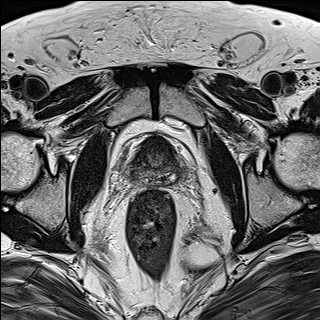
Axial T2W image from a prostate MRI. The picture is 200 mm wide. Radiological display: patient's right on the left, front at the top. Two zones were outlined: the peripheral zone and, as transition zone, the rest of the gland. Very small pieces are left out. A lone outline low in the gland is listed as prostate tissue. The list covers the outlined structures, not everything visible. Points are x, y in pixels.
Findings: Level: base. The peripheral zone is at (148, 177). Transition zone (TZ): (156, 154). On this slice the prostate is 31 mm wide and 30 mm front to back. The peripheral zone has higher T2 signal than the transition zone.